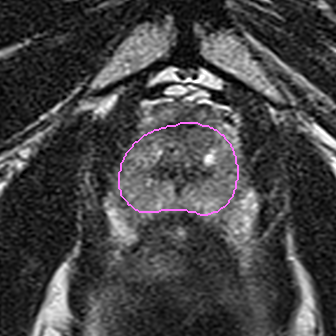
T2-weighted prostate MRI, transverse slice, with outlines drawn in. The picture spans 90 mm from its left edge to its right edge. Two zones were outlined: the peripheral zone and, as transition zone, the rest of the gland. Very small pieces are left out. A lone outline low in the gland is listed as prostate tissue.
Magenta: prostate tissue.
The slice passes through the prostate at the apex.